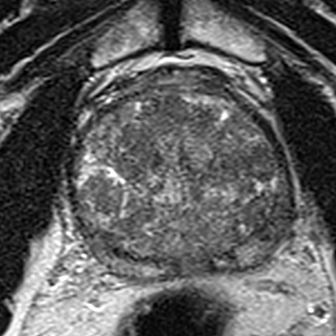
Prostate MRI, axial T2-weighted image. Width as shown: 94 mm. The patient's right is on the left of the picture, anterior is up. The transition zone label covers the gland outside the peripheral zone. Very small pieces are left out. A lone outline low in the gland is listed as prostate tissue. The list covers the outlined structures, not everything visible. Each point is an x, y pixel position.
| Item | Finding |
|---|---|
| Level | mid-gland |
| Peripheral zone | (256, 246) |
| Transition zone | (169, 175) |
| Gland size | 60 x 53 mm (transverse x anteroposterior) |
| Transition zone share | about 85% of the gland's area |